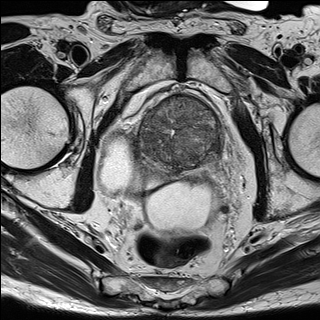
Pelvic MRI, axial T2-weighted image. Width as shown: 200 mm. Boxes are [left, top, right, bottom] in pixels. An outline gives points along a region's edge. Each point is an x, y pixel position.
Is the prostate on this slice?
Yes.
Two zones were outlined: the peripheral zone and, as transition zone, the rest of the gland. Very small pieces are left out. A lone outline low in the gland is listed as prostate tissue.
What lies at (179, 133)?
The transition zone.